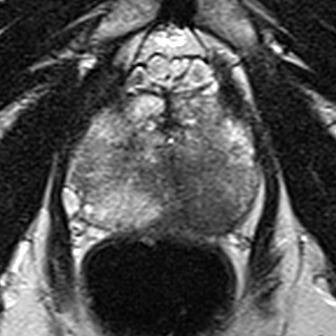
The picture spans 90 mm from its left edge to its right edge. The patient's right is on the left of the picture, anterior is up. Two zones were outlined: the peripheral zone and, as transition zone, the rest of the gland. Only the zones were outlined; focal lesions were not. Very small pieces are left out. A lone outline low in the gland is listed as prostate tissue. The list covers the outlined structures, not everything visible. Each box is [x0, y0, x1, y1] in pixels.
T2-weighted prostate MRI, transverse slice. Position of the peripheral zone (PZ): box [73, 95, 255, 232]. The transition zone is at box [124, 118, 222, 204]. The transition zone makes up about 30% of the gland's cross-section.